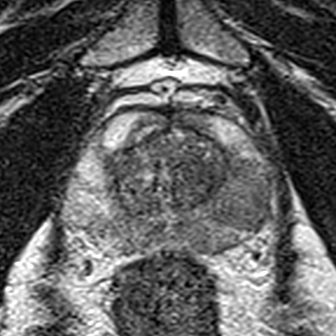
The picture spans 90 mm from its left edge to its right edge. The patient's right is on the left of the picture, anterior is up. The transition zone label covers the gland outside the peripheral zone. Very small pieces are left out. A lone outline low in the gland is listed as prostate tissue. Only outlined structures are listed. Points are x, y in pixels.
Axial T2-weighted MRI of the prostate. Level: mid-gland. The peripheral zone (PZ) is at (222, 221). Position of the transition zone (TZ): (160, 169).